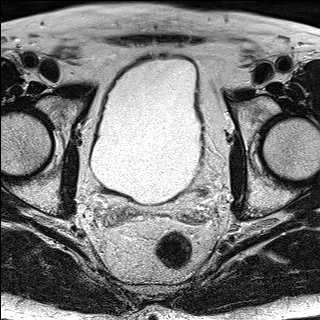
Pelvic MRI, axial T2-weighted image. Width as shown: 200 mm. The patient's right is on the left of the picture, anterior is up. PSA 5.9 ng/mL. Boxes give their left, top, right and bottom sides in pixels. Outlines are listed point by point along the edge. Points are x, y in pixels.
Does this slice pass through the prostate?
This slice does not pass through the prostate. The slice lies above the base of the gland.